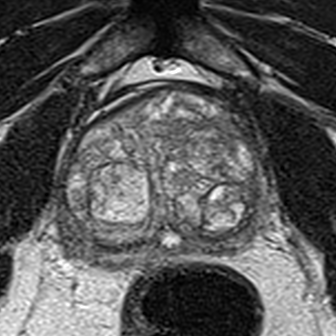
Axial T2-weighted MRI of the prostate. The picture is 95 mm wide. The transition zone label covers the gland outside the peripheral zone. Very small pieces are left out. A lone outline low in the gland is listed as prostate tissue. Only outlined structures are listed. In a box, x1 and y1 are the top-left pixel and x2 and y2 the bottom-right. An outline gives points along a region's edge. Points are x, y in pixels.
- Peripheral zone: outline 264,178 267,196 260,210 258,223 244,244 228,255 188,257 172,253 133,262 116,270 105,270 81,257 72,257 65,248 63,224 58,213 61,189 65,191 67,211 76,229 91,244 117,252 127,242 162,228 178,231 209,246 228,239 241,230 256,213.
- The transition zone is at box x1=63 y1=91 x2=262 y2=252.
- The transition zone makes up about 85% of the gland's cross-section.